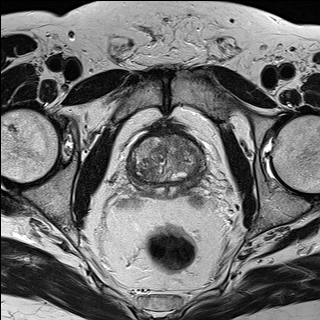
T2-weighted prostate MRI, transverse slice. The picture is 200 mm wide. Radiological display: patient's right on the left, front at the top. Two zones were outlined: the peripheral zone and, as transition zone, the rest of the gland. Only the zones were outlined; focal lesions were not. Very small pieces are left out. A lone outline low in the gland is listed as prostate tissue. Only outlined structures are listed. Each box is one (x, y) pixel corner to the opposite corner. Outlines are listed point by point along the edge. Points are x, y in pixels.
Position of the peripheral zone: outline 197,146 204,155 205,168 202,177 197,184 183,196 161,197 149,195 133,184 128,171 128,162 131,153 135,159 136,172 142,179 160,183 172,183 185,179 195,170 199,158. Transition zone (TZ): box (134, 134) to (199, 183). The gland measures 48 mm transverse by 39 mm anteroposterior on this slice.